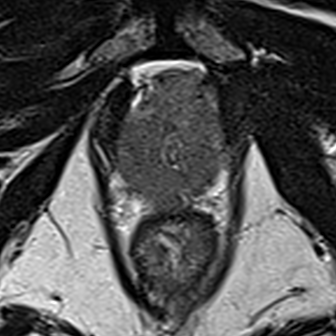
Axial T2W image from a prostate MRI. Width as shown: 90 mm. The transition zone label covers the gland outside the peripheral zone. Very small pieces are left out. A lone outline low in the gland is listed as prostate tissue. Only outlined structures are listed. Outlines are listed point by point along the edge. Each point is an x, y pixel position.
This slice is at the apex. The outlined prostate tissue is at outline 172,80 201,88 221,146 203,186 158,193 123,166 121,127 146,90.